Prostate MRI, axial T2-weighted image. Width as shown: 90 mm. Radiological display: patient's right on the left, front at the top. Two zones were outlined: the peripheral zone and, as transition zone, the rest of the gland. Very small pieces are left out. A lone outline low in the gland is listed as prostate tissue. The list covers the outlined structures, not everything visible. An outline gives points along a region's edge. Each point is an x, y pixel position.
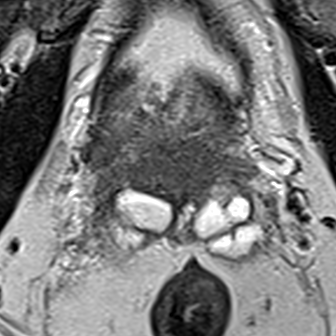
Findings: The slice passes through the prostate at the base. Transition zone (TZ): outline (190, 73) (223, 104) (225, 149) (198, 185) (162, 189) (136, 176) (113, 147) (107, 106) (132, 77) (161, 86).